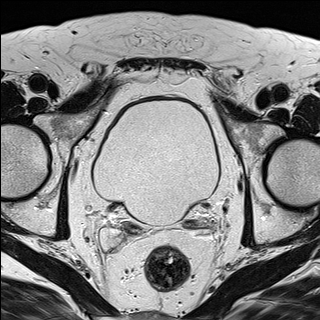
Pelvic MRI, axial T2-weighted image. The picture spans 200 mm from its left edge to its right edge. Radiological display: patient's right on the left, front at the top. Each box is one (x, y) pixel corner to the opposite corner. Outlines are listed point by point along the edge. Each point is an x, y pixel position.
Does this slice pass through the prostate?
This slice does not pass through the prostate. The slice is superior to the prostate base.